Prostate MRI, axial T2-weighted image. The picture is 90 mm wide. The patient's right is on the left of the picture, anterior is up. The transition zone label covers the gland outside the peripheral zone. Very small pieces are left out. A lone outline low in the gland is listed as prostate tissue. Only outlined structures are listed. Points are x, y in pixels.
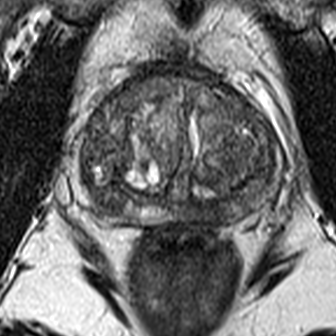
Level: mid-gland. The peripheral zone is at (222, 212). Transition zone: (169, 136). On this slice the prostate is 54 mm wide and 41 mm front to back. About 75% of the gland's area here is transition zone.